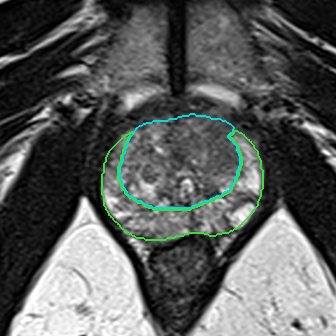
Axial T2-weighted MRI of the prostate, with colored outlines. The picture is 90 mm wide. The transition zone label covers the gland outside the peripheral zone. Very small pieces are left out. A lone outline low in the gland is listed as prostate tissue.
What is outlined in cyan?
The transition zone.
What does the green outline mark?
The peripheral zone (PZ).
The gland measures 44 mm transverse by 34 mm anteroposterior on this slice. About 55% of the gland's area here is transition zone.